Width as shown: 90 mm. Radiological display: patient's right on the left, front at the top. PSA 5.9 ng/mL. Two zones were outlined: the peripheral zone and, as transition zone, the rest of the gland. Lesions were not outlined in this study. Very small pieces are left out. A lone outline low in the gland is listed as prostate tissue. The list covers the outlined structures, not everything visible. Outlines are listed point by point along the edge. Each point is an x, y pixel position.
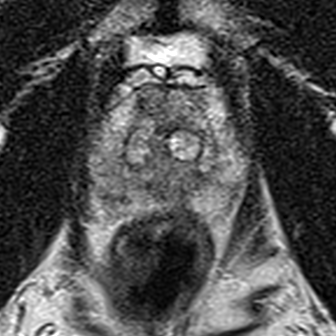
{"study": "Axial T2W image from a prostate MRI", "peripheral zone": "outline 195,86 218,93 234,116 244,164 232,199 213,211 168,207 134,218 111,218 90,211 85,202 85,179 92,142 104,116 130,90 136,91 138,106 122,141 122,163 129,177 159,193 188,193 208,175 215,164 216,144", "transition zone": "outline 144,82 194,85 207,112 217,161 189,194 148,191 124,172 121,140", "gland size": "43 x 36 mm (transverse x anteroposterior)"}